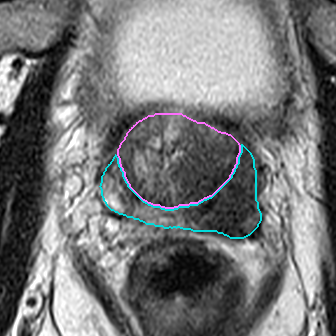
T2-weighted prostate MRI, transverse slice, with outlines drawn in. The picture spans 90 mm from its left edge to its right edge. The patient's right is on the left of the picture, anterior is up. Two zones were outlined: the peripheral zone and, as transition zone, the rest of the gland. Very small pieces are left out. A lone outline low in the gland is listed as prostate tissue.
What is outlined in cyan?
The peripheral zone (PZ).
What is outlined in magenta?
The transition zone (TZ).
The gland measures 44 mm transverse by 34 mm anteroposterior on this slice.